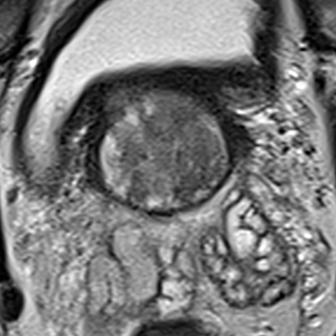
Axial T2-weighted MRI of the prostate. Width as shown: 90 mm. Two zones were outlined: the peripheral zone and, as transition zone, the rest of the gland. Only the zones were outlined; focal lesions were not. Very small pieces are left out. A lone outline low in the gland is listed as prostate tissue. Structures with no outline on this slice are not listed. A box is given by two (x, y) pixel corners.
- Transition zone: box (100, 91)-(226, 210).